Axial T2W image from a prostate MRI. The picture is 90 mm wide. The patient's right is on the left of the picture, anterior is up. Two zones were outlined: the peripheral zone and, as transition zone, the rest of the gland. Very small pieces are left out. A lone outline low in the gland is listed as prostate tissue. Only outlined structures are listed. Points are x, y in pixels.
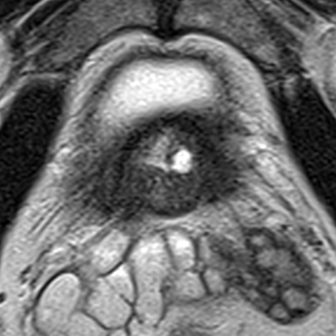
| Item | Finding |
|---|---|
| Level | base |
| Transition zone | (170, 170) |